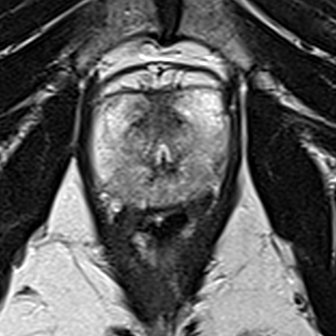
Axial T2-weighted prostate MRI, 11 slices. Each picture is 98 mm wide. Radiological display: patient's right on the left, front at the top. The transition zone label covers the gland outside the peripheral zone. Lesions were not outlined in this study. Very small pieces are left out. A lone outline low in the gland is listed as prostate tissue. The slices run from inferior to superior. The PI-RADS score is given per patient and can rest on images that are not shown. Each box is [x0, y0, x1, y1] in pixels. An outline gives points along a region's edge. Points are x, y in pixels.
Picture 1, apex. Position of the peripheral zone (PZ): box [96, 89, 229, 201].
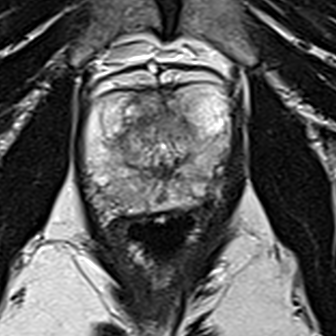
Picture 2, apex. Peripheral zone (PZ): box [85, 85, 231, 207].
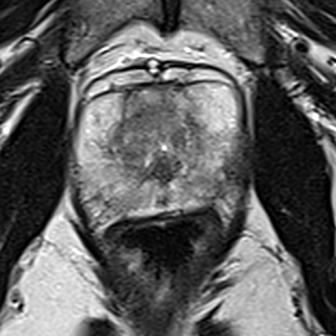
Picture 3, apex. The peripheral zone (PZ) is at outline 208,80 233,87 242,98 244,116 229,172 211,199 186,207 122,207 81,177 76,141 81,110 99,95 126,90 126,119 108,144 113,154 138,179 180,173 192,161 199,136 190,118 175,107 171,85.
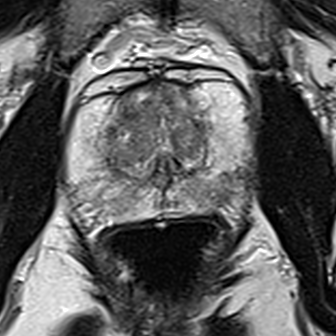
Picture 4, mid-gland. Peripheral zone (PZ): outline 195,82 233,85 248,106 248,160 231,198 216,207 134,222 111,218 90,203 70,181 65,149 72,119 93,97 118,93 102,136 102,152 113,167 153,181 187,177 210,155 201,112 184,95 184,85.
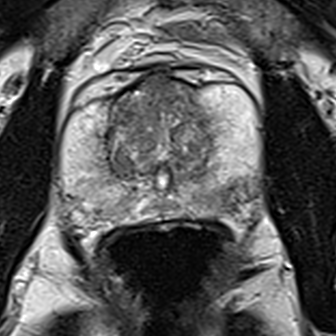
Picture 5, mid-gland. Position of the peripheral zone (PZ): outline 214,85 246,91 257,109 263,142 257,168 216,207 179,216 131,216 91,207 70,192 59,143 79,108 116,96 108,123 108,152 117,171 136,186 167,188 193,175 212,154 214,134 194,89.
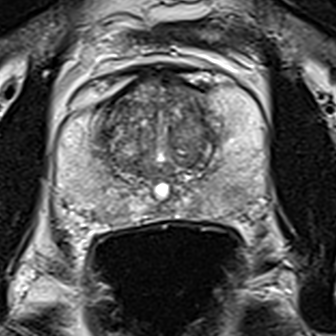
Picture 6, mid-gland. Peripheral zone (PZ): outline 214,85 244,87 263,106 270,128 266,188 250,203 213,216 127,225 106,224 68,203 55,168 61,126 74,113 103,106 100,150 109,172 124,184 153,188 158,199 166,199 169,186 195,175 214,156 216,133 208,106 208,87.
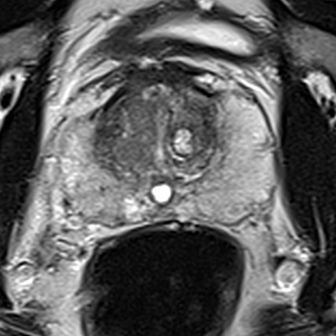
Picture 7, mid-gland. The peripheral zone (PZ) is at outline 213,91 239,93 261,111 272,154 267,203 233,224 151,218 109,225 81,212 61,179 61,141 74,119 105,107 98,131 104,162 135,184 153,186 156,200 165,203 170,186 200,177 216,156 220,122.
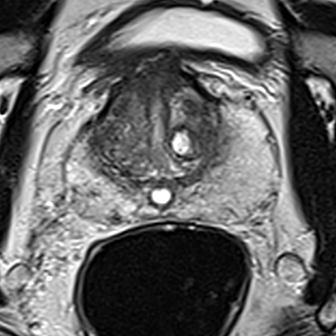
Picture 8, mid-gland. Position of the peripheral zone (PZ): outline 219,102 252,108 272,132 279,147 279,183 270,209 242,222 189,216 105,225 72,203 63,163 85,121 98,117 96,150 104,169 125,188 150,192 155,205 163,205 171,201 171,191 193,179 212,156.
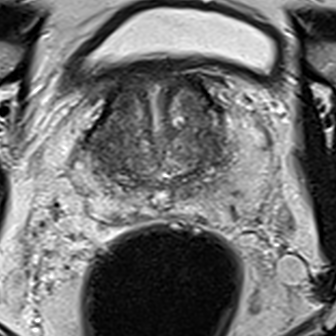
Picture 9, base. Position of the peripheral zone (PZ): outline 219,100 272,135 274,183 261,203 247,214 207,225 102,222 89,213 74,177 81,143 97,151 100,169 121,190 187,184 208,175 218,163.
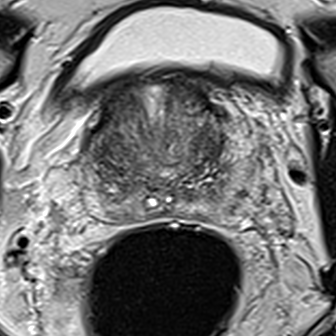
Picture 10, base. Peripheral zone (PZ): outline 225,107 255,144 270,174 268,191 249,225 230,227 193,218 151,218 127,225 100,218 85,203 80,190 80,160 85,150 93,158 100,189 115,201 181,199 210,190 220,182 227,167.
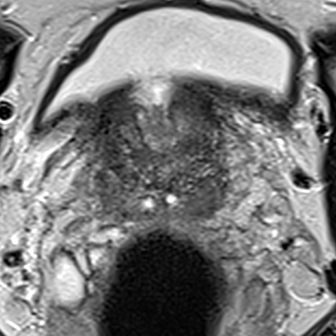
Picture 11, base. The peripheral zone (PZ) is at outline 215,130 222,132 237,147 246,167 246,183 242,194 221,211 227,199 227,166 220,147 220,137.
- Largest cross-section: about 63 x 44 mm (transverse x anteroposterior).
- The transition zone accounts for about 45% of the outlined gland volume.
- About 55% of the outlined gland is peripheral zone.
- PI-RADS category: 2, clinically significant cancer unlikely.